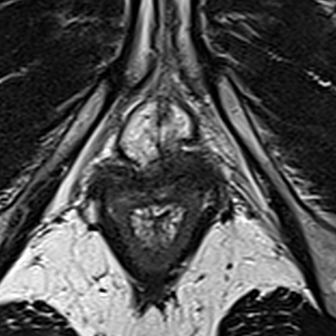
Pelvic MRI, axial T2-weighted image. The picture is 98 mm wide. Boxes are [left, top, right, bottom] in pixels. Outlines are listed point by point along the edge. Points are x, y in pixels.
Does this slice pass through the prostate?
The prostate is not on this slice. The slice lies below the apex of the gland.